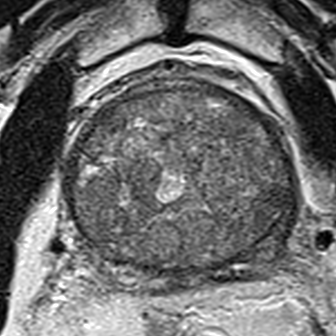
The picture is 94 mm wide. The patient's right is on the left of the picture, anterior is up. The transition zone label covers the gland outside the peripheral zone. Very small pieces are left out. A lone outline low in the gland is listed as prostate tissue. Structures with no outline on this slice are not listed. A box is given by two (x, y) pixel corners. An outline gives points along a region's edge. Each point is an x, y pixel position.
Prostate MRI, axial T2-weighted image. This slice is at the mid-gland. Position of the peripheral zone (PZ): outline (282, 164) (290, 172) (294, 187) (294, 212) (290, 229) (281, 249) (260, 270) (246, 277) (234, 281) (187, 281) (182, 284) (132, 288) (113, 279) (86, 245) (87, 239) (103, 254) (117, 261) (157, 268) (212, 268) (222, 265) (250, 250) (270, 228) (285, 197) (285, 173). Position of the transition zone (TZ): box (73, 93)-(285, 268). The transition zone makes up about 85% of the gland's cross-section.